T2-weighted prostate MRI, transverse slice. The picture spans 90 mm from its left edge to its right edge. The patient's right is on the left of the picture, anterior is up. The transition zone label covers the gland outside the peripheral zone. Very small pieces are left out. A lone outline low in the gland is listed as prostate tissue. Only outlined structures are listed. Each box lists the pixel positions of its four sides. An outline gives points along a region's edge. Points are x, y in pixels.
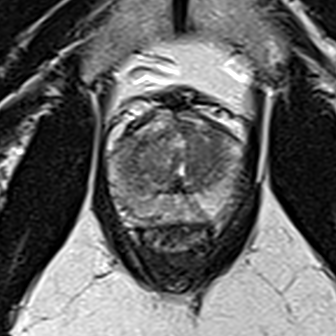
Findings: Peripheral zone: outline (229, 138) (242, 148) (240, 175) (228, 201) (209, 220) (150, 222) (128, 210) (116, 189) (110, 185) (107, 160) (114, 157) (124, 143) (132, 139) (134, 143) (126, 151) (123, 161) (123, 174) (126, 183) (144, 199) (170, 199) (180, 192) (201, 192) (214, 183) (220, 189) (224, 185) (220, 148). The transition zone is at box left=123, top=110, right=230, bottom=199. The gland measures 36 mm transverse by 30 mm anteroposterior on this slice. The peripheral zone has higher T2 signal than the transition zone.